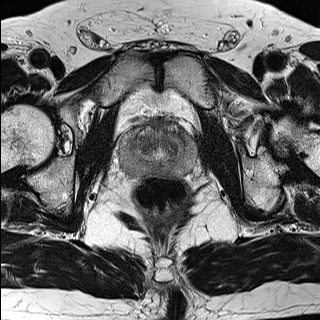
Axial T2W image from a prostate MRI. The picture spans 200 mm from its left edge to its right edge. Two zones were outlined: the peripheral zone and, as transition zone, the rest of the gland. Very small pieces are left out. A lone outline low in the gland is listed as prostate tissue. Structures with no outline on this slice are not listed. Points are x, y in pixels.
Level: mid-gland. Position of the peripheral zone (PZ): (132, 163). Position of the transition zone (TZ): (157, 140). The gland measures 51 mm transverse by 38 mm anteroposterior on this slice. About 45% of the gland's area here is transition zone.